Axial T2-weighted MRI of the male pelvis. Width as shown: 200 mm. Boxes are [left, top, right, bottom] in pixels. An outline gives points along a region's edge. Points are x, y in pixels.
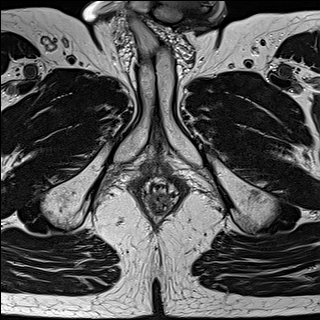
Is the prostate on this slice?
No. The slice lies below the apex of the gland.